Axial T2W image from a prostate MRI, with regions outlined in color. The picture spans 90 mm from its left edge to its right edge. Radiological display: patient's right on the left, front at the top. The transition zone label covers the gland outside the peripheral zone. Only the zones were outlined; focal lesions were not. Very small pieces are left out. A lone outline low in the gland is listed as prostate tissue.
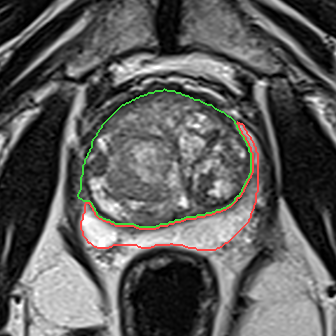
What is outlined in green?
The transition zone.
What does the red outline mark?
The peripheral zone (PZ).
The peripheral zone has higher T2 signal than the transition zone.